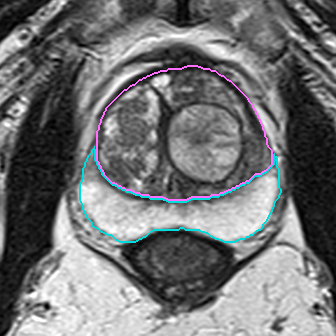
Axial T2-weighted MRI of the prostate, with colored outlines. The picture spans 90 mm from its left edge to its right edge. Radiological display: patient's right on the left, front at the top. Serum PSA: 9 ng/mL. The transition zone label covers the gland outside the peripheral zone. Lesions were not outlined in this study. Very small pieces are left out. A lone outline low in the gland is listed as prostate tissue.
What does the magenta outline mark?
The transition zone (TZ).
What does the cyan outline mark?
The peripheral zone (PZ).